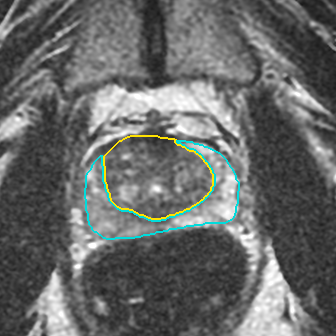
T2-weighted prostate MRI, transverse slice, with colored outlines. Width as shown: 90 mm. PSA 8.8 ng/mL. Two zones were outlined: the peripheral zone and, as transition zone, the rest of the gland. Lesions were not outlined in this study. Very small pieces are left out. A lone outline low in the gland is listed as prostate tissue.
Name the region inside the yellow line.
The transition zone.
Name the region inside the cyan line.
The peripheral zone (PZ).
The slice passes through the prostate at the mid-gland. The gland measures 42 mm transverse by 28 mm anteroposterior on this slice. About 55% of the gland's area here is transition zone. The peripheral zone has higher T2 signal than the transition zone.